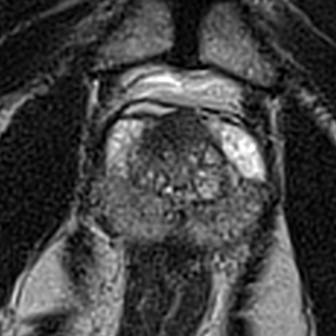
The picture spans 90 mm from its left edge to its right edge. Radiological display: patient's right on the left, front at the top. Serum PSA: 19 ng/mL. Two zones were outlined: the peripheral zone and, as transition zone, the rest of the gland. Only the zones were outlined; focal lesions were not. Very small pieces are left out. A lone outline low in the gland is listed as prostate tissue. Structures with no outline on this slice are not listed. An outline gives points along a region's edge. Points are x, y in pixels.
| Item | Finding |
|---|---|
| Study | Axial T2W image from a prostate MRI |
| Level | mid-gland |
| Peripheral zone | outline 133,117 153,120 130,150 130,168 157,195 204,201 222,189 223,160 201,117 246,132 261,147 267,193 240,239 225,245 133,239 109,224 100,203 100,153 109,132 |
| Transition zone | outline 181,113 199,116 221,150 227,179 214,199 156,196 129,169 129,149 153,117 |
| Gland size | 45 x 35 mm (transverse x anteroposterior) |
| Peripheral zone signal | hyperintense to the transition zone |